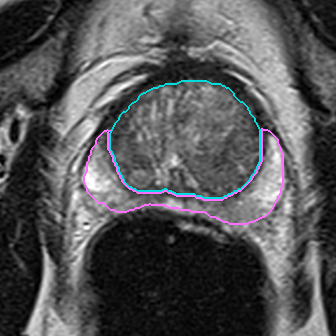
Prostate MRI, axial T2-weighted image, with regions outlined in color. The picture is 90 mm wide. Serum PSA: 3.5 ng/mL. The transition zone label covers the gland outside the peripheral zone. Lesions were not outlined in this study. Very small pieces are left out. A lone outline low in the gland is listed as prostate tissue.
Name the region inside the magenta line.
The peripheral zone (PZ).
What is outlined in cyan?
The transition zone.
The peripheral zone has higher T2 signal than the transition zone.